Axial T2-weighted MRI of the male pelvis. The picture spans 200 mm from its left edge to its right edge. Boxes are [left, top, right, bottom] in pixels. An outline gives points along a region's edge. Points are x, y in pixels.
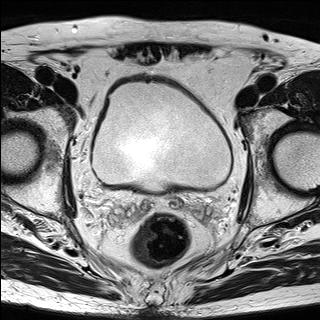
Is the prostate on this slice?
No. The slice is superior to the prostate base.